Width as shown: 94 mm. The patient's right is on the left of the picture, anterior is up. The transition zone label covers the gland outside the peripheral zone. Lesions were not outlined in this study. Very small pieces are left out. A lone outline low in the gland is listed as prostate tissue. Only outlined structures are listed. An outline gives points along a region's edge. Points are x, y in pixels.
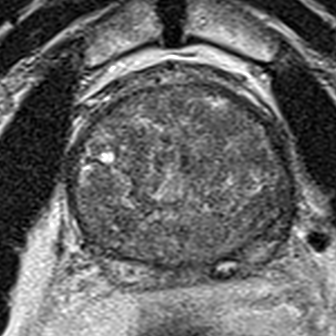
{"study": "Axial T2W image from a prostate MRI", "level": "mid-gland", "peripheral zone (PZ)": "outline 272,148 281,154 292,183 292,216 281,245 253,270 213,284 135,292 102,272 88,253 82,239 78,213 88,232 101,245 134,263 189,268 208,263 246,245 270,224 285,199 285,177 274,159", "transition zone": "outline 165,85 198,85 237,101 286,176 286,200 271,226 238,251 190,269 108,253 74,205 76,161 90,131 120,99", "gland size": "61 x 58 mm (transverse x anteroposterior)", "transition zone share": "about 85% of the gland's area"}